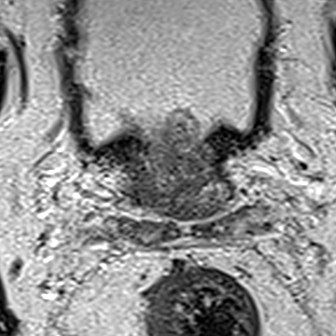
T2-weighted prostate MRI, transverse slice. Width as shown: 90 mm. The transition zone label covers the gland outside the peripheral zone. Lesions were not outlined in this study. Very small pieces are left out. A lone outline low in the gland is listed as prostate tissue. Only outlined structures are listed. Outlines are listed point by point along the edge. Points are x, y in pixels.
Findings: This slice is at the base. Transition zone (TZ): outline 174,112 201,126 226,180 222,203 200,216 159,211 136,186 145,143.